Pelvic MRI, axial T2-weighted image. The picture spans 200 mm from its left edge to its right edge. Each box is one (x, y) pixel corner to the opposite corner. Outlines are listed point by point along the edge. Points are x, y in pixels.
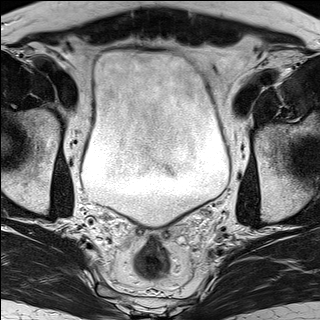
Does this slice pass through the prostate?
The prostate is not on this slice. The slice is superior to the prostate base.